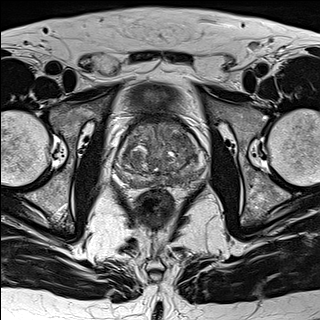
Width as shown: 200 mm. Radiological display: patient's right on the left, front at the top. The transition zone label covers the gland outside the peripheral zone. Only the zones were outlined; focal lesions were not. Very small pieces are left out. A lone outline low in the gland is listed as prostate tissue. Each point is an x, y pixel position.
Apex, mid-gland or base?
Mid-gland.
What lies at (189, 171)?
The peripheral zone (PZ).
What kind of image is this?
Axial T2-weighted MRI of the prostate.
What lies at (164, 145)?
The transition zone (TZ).